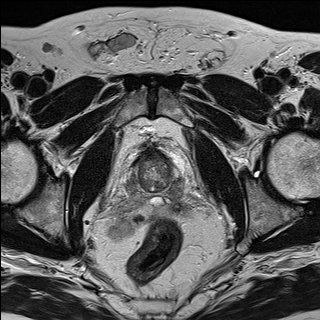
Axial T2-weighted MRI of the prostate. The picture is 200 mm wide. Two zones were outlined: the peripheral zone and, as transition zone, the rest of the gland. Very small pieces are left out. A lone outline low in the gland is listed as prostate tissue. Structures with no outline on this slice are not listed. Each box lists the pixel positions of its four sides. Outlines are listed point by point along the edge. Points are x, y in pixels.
This slice is at the mid-gland. Peripheral zone (PZ): outline (138, 165) (137, 181) (138, 184) (144, 190) (150, 192) (157, 192) (163, 190) (169, 183) (172, 165) (180, 173) (182, 181) (181, 189) (175, 193) (165, 193) (153, 196) (140, 196) (132, 194) (128, 189) (128, 181) (132, 170). Position of the transition zone (TZ): box left=137, top=153, right=173, bottom=192.